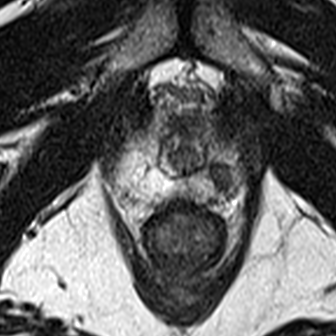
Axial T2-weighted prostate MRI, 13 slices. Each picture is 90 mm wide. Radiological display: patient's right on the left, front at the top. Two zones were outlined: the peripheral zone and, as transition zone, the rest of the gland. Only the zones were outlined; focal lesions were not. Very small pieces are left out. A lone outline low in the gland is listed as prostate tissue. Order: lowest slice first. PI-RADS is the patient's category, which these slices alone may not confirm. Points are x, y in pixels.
Picture 1, apex. Position of the transition zone: (182, 149).
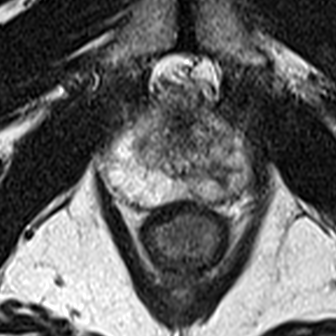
Picture 2, apex. Position of the transition zone: (181, 145).
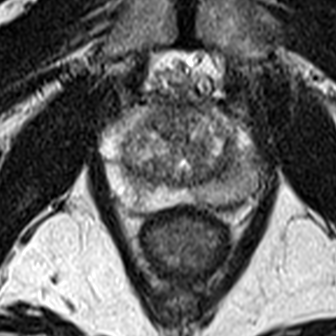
Picture 3, apex. The transition zone is at (173, 145).
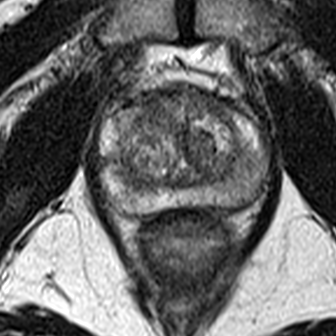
Picture 4, apex. Transition zone: (182, 139).
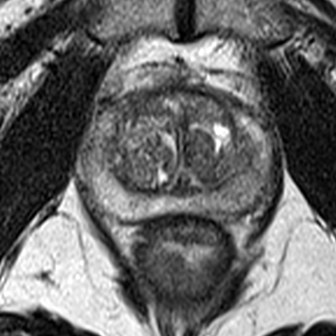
Picture 5, mid-gland. The transition zone is at (178, 141).
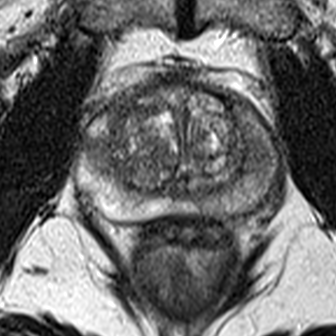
Picture 6, mid-gland. The transition zone is at (178, 139).
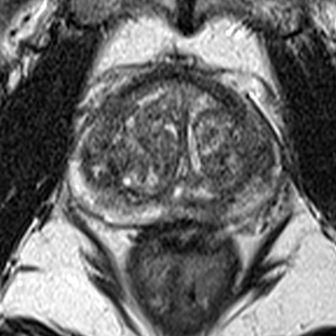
Picture 7, mid-gland. Transition zone: (181, 143).
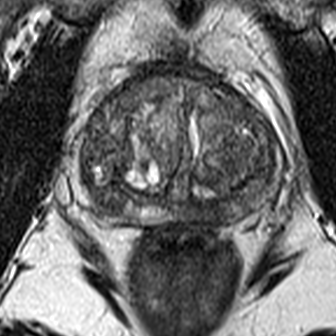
Picture 8, mid-gland. Transition zone: (169, 136).
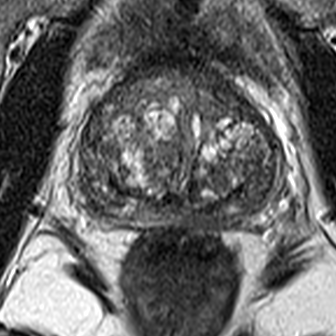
Picture 9, mid-gland. Transition zone: (169, 136).
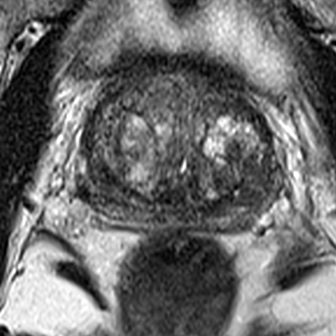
Picture 10, base. Position of the transition zone: (183, 142).
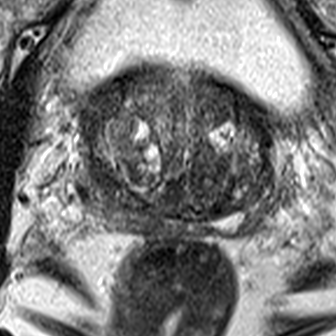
Picture 11, base. Position of the transition zone: (182, 147).
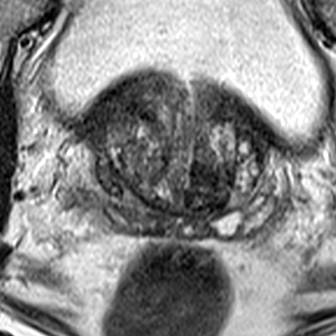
Picture 12, base. Position of the transition zone: (180, 151).
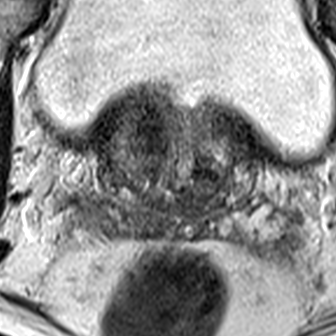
Picture 13, base. The transition zone is at (160, 154).
At its widest the gland measures about 54 mm transverse by 41 mm anteroposterior. About 70% of the outlined gland is transition zone. PI-RADS category: 2, clinically significant cancer unlikely.